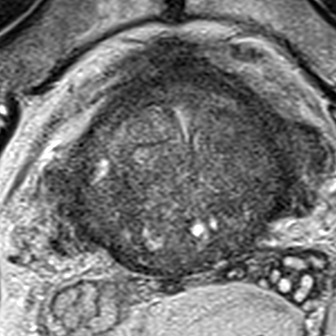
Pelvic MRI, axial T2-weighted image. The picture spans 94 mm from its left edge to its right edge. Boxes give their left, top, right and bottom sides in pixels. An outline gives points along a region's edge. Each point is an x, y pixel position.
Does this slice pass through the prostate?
Yes.
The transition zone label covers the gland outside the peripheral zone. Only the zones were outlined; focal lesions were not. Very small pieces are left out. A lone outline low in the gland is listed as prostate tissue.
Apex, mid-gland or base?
Base.
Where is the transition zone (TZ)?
Box left=86, top=89, right=270, bottom=268.